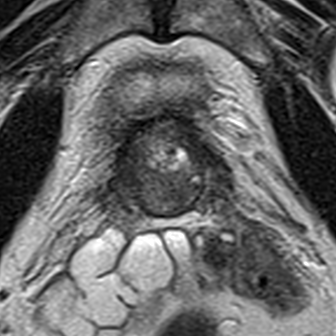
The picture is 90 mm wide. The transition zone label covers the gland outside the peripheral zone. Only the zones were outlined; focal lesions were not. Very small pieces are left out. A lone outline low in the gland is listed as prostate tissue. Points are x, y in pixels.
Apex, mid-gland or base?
Base.
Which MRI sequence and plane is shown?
T2-weighted prostate MRI, transverse slice.
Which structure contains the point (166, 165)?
The transition zone.